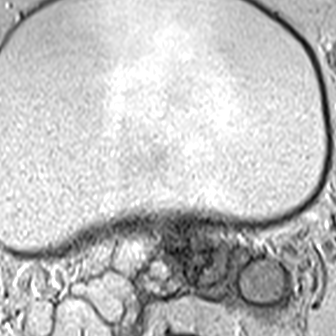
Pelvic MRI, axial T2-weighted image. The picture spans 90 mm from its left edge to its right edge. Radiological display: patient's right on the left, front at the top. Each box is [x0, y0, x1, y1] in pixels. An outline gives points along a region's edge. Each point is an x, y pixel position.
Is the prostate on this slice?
No. The slice is superior to the prostate base.